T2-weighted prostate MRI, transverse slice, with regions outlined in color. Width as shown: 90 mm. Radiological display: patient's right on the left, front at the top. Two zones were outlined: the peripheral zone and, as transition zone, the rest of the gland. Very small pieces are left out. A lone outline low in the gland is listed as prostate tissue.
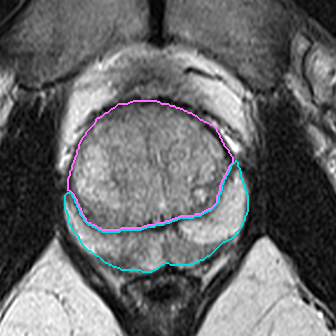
{"cyan": "peripheral zone", "magenta": "transition zone (TZ)"}